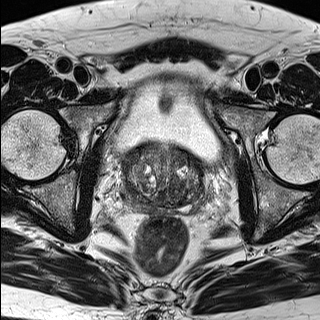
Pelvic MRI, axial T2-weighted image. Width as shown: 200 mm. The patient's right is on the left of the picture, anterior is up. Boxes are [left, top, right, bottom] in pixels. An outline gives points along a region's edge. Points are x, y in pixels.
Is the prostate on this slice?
Yes.
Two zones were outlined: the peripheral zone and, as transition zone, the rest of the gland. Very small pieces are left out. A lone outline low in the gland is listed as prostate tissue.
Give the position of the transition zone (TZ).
Box [130, 148, 199, 206].
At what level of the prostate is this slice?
Base.